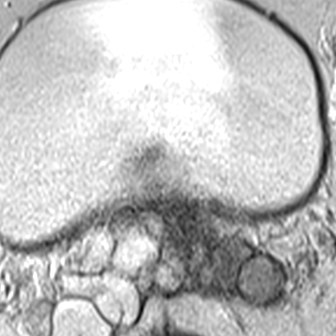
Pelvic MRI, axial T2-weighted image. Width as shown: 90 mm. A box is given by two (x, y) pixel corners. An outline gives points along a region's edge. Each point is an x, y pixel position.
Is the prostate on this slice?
No. The slice lies above the base of the gland.